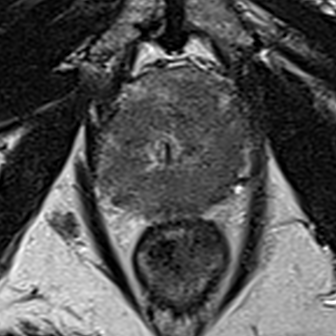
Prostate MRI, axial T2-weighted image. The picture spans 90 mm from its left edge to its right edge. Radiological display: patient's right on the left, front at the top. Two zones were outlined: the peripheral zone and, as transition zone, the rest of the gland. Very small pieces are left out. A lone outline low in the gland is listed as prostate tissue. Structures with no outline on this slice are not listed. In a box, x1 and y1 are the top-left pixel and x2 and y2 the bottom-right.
Outlined prostate tissue: box x1=95 y1=68 x2=251 y2=215.